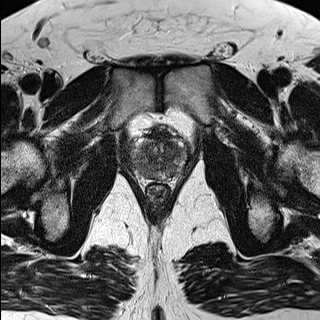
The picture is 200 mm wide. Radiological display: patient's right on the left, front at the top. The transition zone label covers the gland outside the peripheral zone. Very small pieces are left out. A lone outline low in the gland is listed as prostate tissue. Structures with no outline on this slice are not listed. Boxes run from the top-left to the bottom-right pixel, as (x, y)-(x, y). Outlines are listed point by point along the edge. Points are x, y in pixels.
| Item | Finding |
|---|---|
| Study | Axial T2-weighted MRI of the prostate |
| Level | mid-gland |
| Peripheral zone (PZ) | outline (169, 140) (180, 140) (187, 147) (187, 156) (182, 166) (167, 178) (150, 178) (141, 174) (133, 164) (134, 149) (144, 141) (153, 141) (145, 150) (145, 159) (150, 166) (162, 168) (169, 164) (175, 156) (175, 148) |
| Transition zone (TZ) | box (145, 141)-(175, 168) |
| Gland size | 34 x 24 mm (transverse x anteroposterior) |